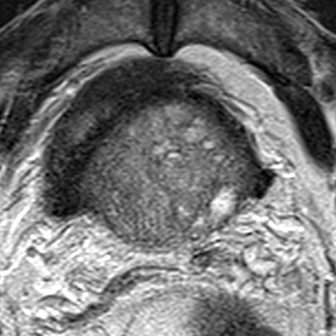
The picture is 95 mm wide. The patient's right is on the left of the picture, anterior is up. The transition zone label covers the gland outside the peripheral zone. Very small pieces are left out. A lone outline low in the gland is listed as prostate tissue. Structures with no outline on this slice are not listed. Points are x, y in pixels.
Prostate MRI, axial T2-weighted image. This slice is at the base. The transition zone (TZ) is at (169, 170).